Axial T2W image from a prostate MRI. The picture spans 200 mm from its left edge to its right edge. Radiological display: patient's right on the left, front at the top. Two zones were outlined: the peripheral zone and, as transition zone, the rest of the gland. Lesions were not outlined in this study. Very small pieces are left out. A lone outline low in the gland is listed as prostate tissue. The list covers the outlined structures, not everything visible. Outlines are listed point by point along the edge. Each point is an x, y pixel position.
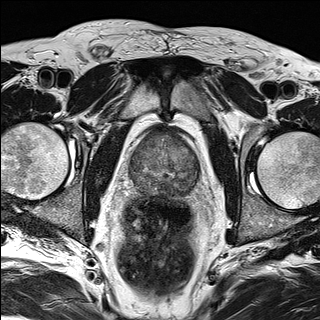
Findings: The peripheral zone (PZ) is at outline 134,157 145,171 158,176 170,172 178,173 186,171 198,161 198,173 194,185 186,194 174,194 166,188 141,190 132,178 132,161. Transition zone: outline 153,135 177,138 189,147 198,162 184,172 159,176 147,173 135,156 141,144. The transition zone makes up about 60% of the gland's cross-section.